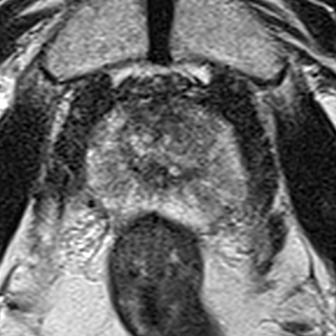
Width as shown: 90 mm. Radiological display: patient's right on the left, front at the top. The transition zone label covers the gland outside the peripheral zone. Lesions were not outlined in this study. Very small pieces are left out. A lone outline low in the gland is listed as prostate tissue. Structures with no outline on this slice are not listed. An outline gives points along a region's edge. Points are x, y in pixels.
Axial T2-weighted MRI of the prostate. The peripheral zone is at outline (151, 94) (195, 101) (232, 126) (244, 152) (244, 190) (229, 215) (181, 225) (120, 213) (93, 191) (90, 136) (113, 106), with a gap at outline (149, 101) (174, 101) (202, 118) (207, 154) (191, 173) (157, 176) (126, 154) (125, 120). The transition zone (TZ) is at outline (149, 101) (174, 101) (202, 118) (207, 154) (191, 173) (157, 176) (126, 154) (125, 120). On this slice the prostate is 42 mm wide and 34 mm front to back. About 30% of the gland's area here is transition zone.